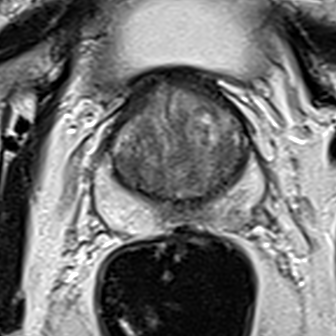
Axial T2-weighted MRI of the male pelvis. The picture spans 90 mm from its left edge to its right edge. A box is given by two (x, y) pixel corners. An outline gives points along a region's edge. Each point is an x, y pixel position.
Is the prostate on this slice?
Yes.
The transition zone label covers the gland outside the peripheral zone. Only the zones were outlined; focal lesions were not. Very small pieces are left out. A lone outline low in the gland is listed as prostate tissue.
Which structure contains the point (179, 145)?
The transition zone (TZ).
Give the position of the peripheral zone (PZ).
Outline (244, 136) (260, 169) (262, 193) (243, 224) (232, 229) (180, 224) (134, 236) (116, 231) (99, 216) (92, 180) (107, 150) (115, 171) (133, 189) (187, 201) (227, 180) (243, 158).